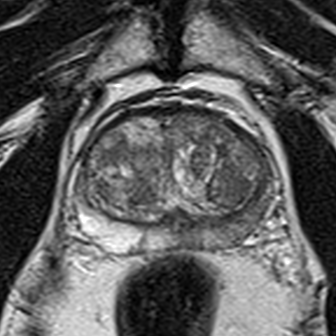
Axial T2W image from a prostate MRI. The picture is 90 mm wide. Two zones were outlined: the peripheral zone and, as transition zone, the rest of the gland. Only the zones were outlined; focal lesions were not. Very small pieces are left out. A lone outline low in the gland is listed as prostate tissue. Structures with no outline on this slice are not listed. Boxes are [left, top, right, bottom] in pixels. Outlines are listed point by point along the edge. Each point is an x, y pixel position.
Findings: This slice is at the mid-gland. Peripheral zone (PZ): outline 262,152 273,172 273,198 254,233 233,247 117,255 100,247 77,221 75,192 83,167 84,188 89,200 123,220 152,224 163,220 210,220 234,215 243,210 263,186 266,168. Transition zone (TZ): box [82, 108, 266, 224]. About 70% of the gland's area here is transition zone.